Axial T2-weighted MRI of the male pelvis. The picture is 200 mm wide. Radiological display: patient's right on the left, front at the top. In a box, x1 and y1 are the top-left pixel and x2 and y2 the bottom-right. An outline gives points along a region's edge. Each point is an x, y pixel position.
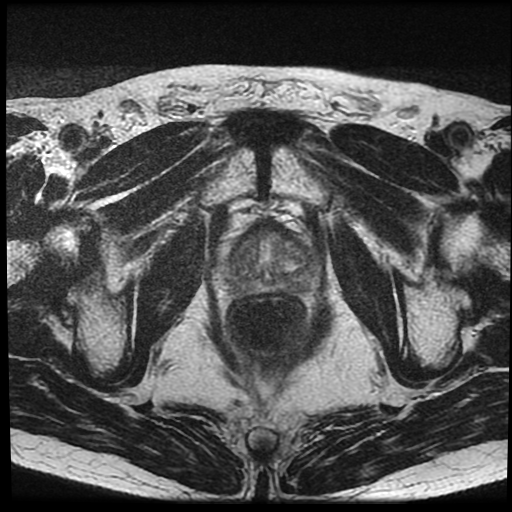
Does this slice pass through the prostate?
Yes.
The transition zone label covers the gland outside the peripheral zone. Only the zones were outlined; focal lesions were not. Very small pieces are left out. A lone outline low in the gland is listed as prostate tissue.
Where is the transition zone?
Box x1=226 y1=220 x2=306 y2=279.
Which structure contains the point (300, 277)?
The peripheral zone.